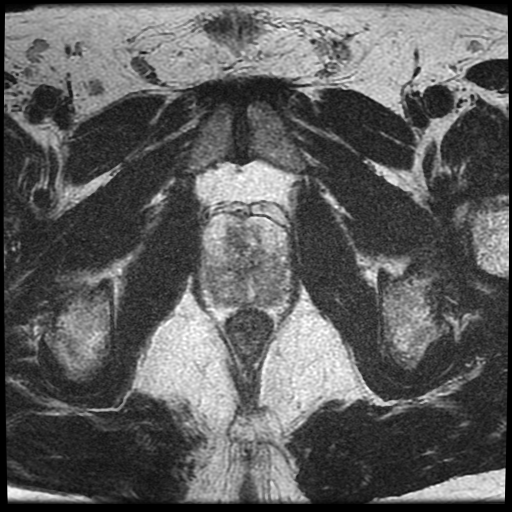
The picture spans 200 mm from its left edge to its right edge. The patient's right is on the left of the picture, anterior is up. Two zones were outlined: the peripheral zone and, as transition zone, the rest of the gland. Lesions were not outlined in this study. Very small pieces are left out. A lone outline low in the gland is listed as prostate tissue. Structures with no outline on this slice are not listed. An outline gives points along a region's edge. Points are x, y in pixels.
- Prostate MRI, axial T2-weighted image.
- Peripheral zone (PZ): outline 222,214 241,217 239,226 231,223 225,232 225,255 239,269 254,268 267,247 264,232 246,224 245,217 268,216 286,231 290,239 289,279 286,294 278,303 265,308 233,308 210,295 202,268 203,232 210,219.
- The transition zone is at outline 241,216 268,237 263,260 250,271 232,266 225,256 225,231 230,222 238,225.
- About 25% of the gland's area here is transition zone.